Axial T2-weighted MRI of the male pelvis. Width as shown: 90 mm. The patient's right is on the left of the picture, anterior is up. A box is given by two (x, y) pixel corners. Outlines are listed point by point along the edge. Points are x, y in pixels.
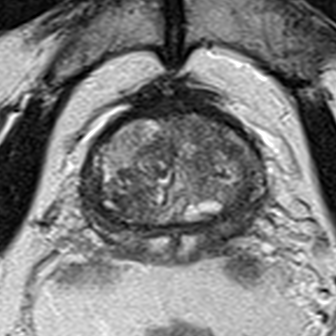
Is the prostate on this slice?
Yes.
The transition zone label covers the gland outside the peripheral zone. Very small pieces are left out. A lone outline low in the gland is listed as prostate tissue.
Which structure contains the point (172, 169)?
The transition zone (TZ).
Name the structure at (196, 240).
The peripheral zone.